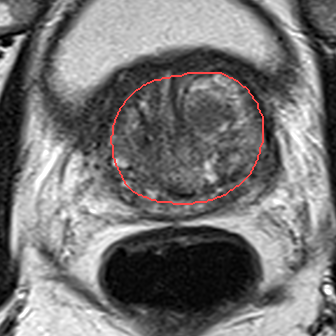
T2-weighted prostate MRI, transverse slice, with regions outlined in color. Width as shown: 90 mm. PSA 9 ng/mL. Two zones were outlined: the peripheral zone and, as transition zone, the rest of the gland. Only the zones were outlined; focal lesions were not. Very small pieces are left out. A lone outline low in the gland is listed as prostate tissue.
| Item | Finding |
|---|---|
| Red | transition zone |